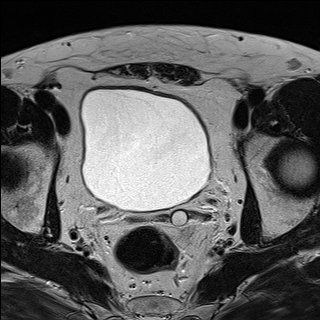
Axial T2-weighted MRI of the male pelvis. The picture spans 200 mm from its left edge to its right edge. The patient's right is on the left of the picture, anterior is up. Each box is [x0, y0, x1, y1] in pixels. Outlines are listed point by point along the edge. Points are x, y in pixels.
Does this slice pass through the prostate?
No. The slice is superior to the prostate base.